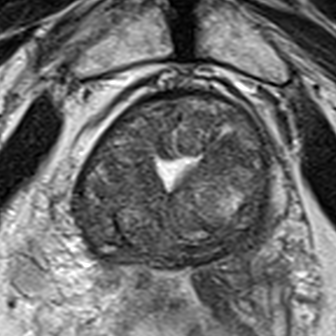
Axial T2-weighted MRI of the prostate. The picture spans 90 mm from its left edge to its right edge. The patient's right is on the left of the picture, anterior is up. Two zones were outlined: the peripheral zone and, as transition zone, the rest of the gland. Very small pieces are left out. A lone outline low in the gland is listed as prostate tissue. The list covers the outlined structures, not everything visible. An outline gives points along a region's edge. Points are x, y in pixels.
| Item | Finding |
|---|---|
| Level | mid-gland |
| Peripheral zone (PZ) | outline 264,148 275,157 282,174 282,210 273,226 261,238 225,257 204,264 140,266 104,255 86,233 84,192 93,170 114,229 128,248 155,259 192,259 216,252 239,238 252,225 261,209 266,194 |
| Transition zone | outline 170,96 231,106 268,153 268,195 254,228 193,261 126,250 90,171 112,125 |